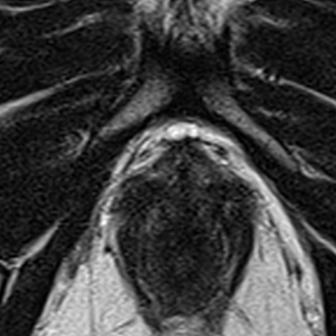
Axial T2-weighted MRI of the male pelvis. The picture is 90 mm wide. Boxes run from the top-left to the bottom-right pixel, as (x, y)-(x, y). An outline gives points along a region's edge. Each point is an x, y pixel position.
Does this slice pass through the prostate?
No. The slice is inferior to the prostate apex.